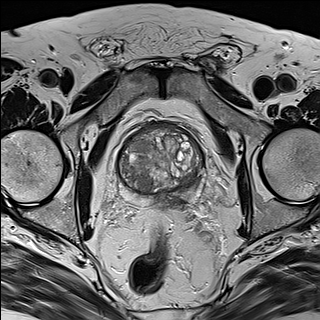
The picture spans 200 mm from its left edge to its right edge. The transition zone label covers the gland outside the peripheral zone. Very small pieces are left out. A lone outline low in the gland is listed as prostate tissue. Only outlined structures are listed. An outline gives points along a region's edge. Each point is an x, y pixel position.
Findings: T2-weighted prostate MRI, transverse slice. The slice passes through the prostate at the mid-gland. Peripheral zone (PZ): outline 201,176 198,191 191,201 184,201 177,198 161,198 150,205 139,206 129,203 121,197 117,190 118,177 124,184 134,191 142,193 160,193 183,187. Position of the transition zone: outline 155,122 178,127 190,136 203,152 205,171 197,179 172,192 136,193 117,177 117,164 130,138. On this slice the prostate is 54 mm wide and 52 mm front to back.